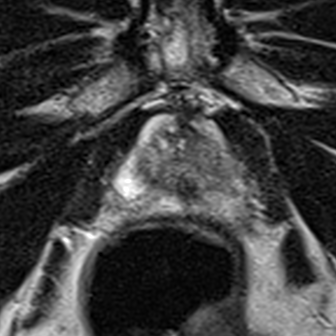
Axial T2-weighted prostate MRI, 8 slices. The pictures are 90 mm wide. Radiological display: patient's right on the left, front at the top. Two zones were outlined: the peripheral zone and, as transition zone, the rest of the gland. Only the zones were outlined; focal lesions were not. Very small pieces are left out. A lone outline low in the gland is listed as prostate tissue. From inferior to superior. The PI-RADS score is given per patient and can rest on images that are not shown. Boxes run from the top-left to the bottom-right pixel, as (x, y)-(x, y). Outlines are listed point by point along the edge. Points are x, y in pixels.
Picture 1, apex. Peripheral zone (PZ): outline (159, 111) (183, 111) (219, 129) (250, 192) (246, 223) (118, 211) (115, 178) (142, 127), leaving out outline (168, 125) (204, 133) (221, 145) (234, 172) (228, 189) (185, 194) (156, 184) (144, 172) (142, 159) (151, 139).
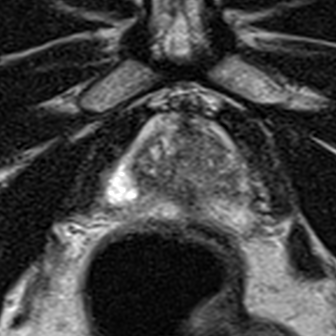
Picture 2, apex. Position of the peripheral zone (PZ): outline (168, 114) (176, 115) (172, 126) (137, 156) (132, 171) (135, 185) (151, 194) (185, 198) (210, 198) (232, 191) (237, 185) (237, 167) (223, 144) (195, 124) (196, 117) (208, 119) (228, 136) (249, 176) (256, 217) (251, 229) (244, 233) (224, 233) (199, 222) (133, 217) (109, 210) (102, 195) (104, 179) (123, 162) (147, 126).
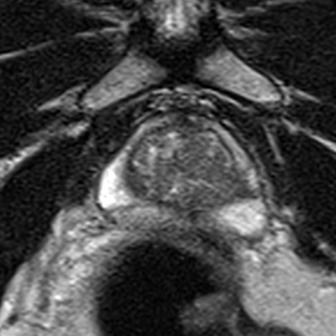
Picture 3, mid-gland. Peripheral zone (PZ): outline (166, 111) (175, 118) (150, 131) (132, 155) (132, 174) (140, 188) (186, 208) (217, 208) (242, 195) (244, 183) (226, 145) (210, 126) (191, 119) (189, 113) (207, 115) (235, 134) (251, 161) (265, 206) (263, 231) (246, 238) (191, 224) (123, 226) (107, 219) (95, 193) (102, 176) (137, 127) (151, 115).
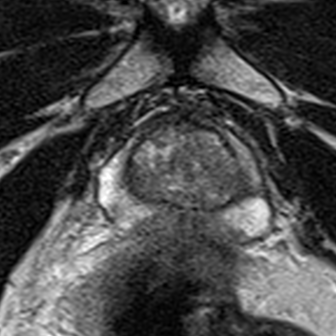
Picture 4, mid-gland. Peripheral zone (PZ): outline (224, 129) (249, 143) (268, 184) (272, 226) (263, 238) (213, 236) (168, 222) (124, 224) (104, 211) (100, 203) (102, 171) (133, 131) (142, 135) (128, 160) (128, 183) (137, 194) (153, 203) (169, 201) (186, 208) (224, 210) (244, 188) (244, 176).
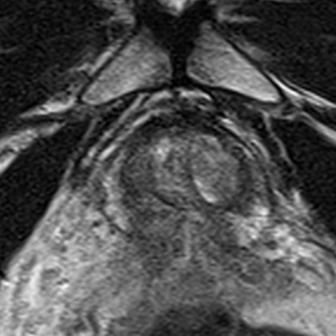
Picture 5, mid-gland. Peripheral zone (PZ): outline (229, 134) (249, 148) (268, 186) (268, 225) (258, 240) (229, 250) (155, 243) (131, 236) (109, 214) (104, 203) (104, 177) (109, 162) (129, 138) (132, 147) (123, 168) (123, 183) (131, 198) (169, 210) (231, 208) (244, 197) (249, 177) (230, 145).
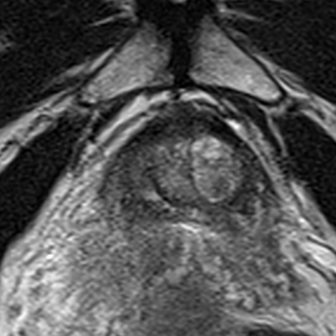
Picture 6, mid-gland. Peripheral zone (PZ): outline (229, 136) (254, 160) (263, 176) (265, 205) (253, 222) (184, 224) (161, 219) (128, 219) (111, 211) (104, 194) (107, 171) (114, 159) (136, 140) (149, 147) (153, 183) (164, 198) (183, 205) (217, 205) (231, 201) (244, 183) (247, 162).
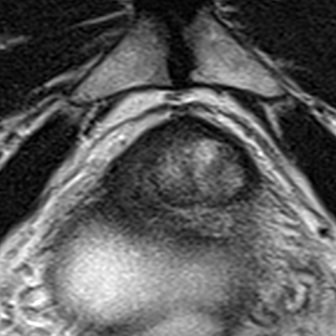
Picture 7, base. The peripheral zone (PZ) is at outline (134, 148) (140, 181) (150, 194) (167, 201) (226, 203) (244, 190) (250, 171) (256, 178) (256, 202) (249, 219) (227, 238) (198, 238) (142, 219) (114, 196) (116, 169).
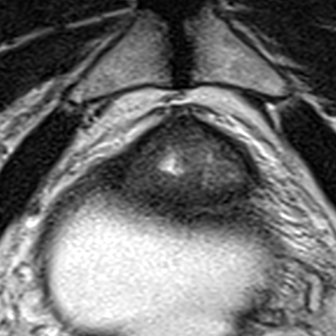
Picture 8, base. Position of the transition zone: box (135, 122)-(251, 208).
{"gland": "44 x 36 mm (transverse x anteroposterior) at its widest", "transition zone": "about 55% of the outlined gland", "peripheral zone": "about 45% of the outlined gland", "PI-RADS": "5 (clinically significant cancer highly likely)"}